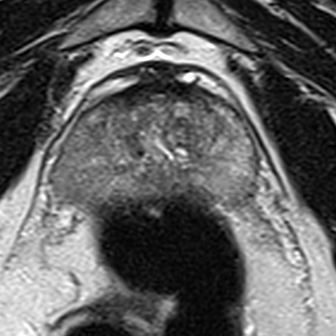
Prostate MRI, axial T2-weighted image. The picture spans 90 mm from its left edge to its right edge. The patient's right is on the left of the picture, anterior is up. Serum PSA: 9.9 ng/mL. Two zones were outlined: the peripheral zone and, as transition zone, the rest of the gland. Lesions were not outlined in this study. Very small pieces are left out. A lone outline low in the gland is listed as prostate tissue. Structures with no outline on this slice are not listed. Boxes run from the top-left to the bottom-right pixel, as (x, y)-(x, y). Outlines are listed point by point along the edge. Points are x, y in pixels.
- This slice is at the mid-gland.
- Peripheral zone: outline (208, 94) (229, 104) (248, 130) (258, 170) (246, 199) (218, 204) (192, 195) (152, 195) (104, 209) (82, 209) (62, 199) (52, 172) (91, 109) (109, 100) (107, 149) (114, 159) (174, 171) (209, 156) (222, 140) (222, 125) (205, 105).
- The transition zone is at box (107, 87)-(224, 171).
- On this slice the prostate is 56 mm wide and 33 mm front to back.